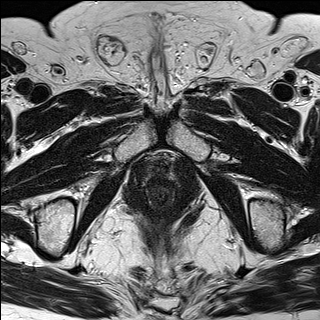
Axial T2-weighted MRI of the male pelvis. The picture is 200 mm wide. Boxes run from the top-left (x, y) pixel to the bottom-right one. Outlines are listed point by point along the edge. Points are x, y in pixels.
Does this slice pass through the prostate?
No. The slice lies below the apex of the gland.